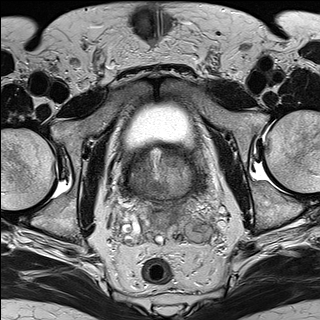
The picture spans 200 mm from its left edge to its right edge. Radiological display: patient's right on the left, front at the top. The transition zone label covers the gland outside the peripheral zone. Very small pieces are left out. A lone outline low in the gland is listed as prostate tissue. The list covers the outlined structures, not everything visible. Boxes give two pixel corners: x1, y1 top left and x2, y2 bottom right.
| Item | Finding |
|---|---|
| Study | Axial T2-weighted MRI of the prostate |
| Level | base |
| Transition zone (TZ) | box x1=131 y1=157 x2=191 y2=197 |